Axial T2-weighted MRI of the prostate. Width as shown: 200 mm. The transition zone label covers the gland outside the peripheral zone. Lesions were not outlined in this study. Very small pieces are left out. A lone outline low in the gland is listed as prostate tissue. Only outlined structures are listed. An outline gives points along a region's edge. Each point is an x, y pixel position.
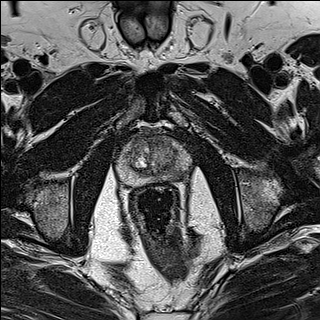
Findings: Peripheral zone: outline 167,135 176,138 190,154 191,163 187,175 178,181 163,181 138,187 122,182 117,174 117,158 135,138 129,154 129,162 133,168 156,171 174,161 176,153. Position of the transition zone: outline 141,135 167,135 176,152 174,162 157,171 132,168 129,153 136,137. About 45% of the gland's area here is transition zone.